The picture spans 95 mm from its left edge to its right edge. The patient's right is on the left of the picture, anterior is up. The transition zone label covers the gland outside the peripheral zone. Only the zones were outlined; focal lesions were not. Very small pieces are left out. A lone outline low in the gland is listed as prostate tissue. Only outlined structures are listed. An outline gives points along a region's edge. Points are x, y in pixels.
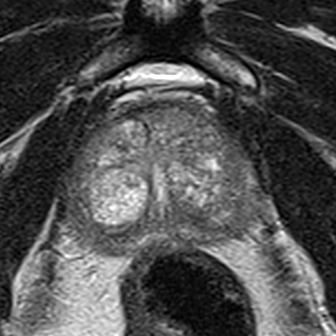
- Axial T2-weighted MRI of the prostate.
- This slice is at the apex.
- The peripheral zone is at outline 152,222 204,224 217,232 170,244 130,246 112,241.
- Position of the transition zone: outline 153,105 191,108 225,132 246,182 238,212 222,231 153,223 107,243 75,214 75,163 100,127.
- The gland measures 49 mm transverse by 39 mm anteroposterior on this slice.
- The transition zone makes up about 90% of the gland's cross-section.